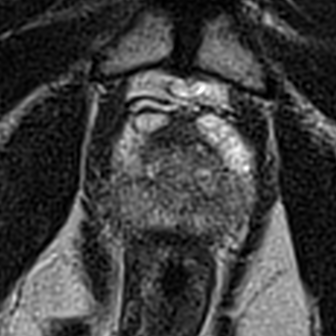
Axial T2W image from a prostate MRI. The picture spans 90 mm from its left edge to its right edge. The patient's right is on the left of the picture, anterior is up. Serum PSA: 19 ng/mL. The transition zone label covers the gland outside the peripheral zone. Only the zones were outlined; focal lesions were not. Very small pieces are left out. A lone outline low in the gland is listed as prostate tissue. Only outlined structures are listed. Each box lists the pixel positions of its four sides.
{"peripheral zone (PZ)": "box left=109, top=114, right=258, bottom=236", "transition zone": "box left=141, top=114, right=220, bottom=210", "gland size": "40 x 33 mm (transverse x anteroposterior)", "peripheral zone signal": "hyperintense to the transition zone"}